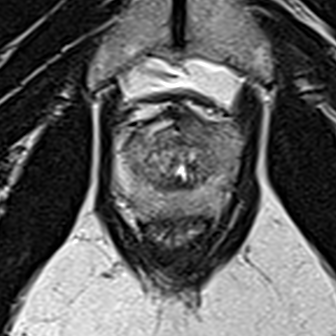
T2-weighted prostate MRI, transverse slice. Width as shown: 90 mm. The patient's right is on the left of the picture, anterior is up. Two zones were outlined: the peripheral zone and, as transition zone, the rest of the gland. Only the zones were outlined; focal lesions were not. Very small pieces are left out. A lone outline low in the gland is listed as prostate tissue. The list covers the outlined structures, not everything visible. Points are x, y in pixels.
- This slice is at the apex.
- Position of the peripheral zone (PZ): (187, 199).
- Position of the transition zone: (173, 153).
- The transition zone makes up about 65% of the gland's cross-section.